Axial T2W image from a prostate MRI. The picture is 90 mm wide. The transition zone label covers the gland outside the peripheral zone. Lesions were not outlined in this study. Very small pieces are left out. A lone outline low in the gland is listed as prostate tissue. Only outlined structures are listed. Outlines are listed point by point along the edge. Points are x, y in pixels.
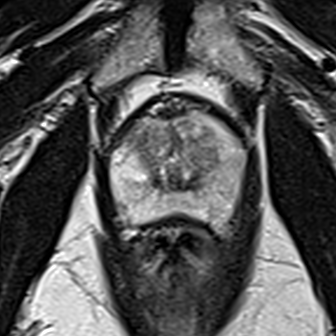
Findings: Position of the peripheral zone (PZ): outline (144, 120) (139, 153) (148, 162) (155, 183) (166, 191) (179, 191) (195, 182) (218, 157) (216, 122) (232, 131) (243, 149) (246, 167) (237, 209) (229, 222) (209, 226) (184, 215) (170, 215) (157, 222) (132, 224) (120, 217) (108, 193) (106, 169) (118, 140) (132, 124). Transition zone: outline (173, 114) (215, 119) (219, 156) (196, 182) (165, 192) (139, 154) (139, 136) (146, 119). On this slice the prostate is 38 mm wide and 30 mm front to back. The peripheral zone has higher T2 signal than the transition zone.